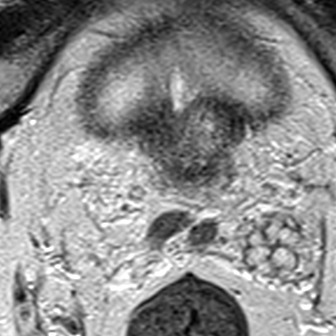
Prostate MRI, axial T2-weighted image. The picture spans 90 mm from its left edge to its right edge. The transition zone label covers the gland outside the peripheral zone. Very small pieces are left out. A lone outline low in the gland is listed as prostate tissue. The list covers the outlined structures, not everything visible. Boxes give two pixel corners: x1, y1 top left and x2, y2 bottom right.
{"level": "base", "transition zone": "box x1=174 y1=101 x2=228 y2=153"}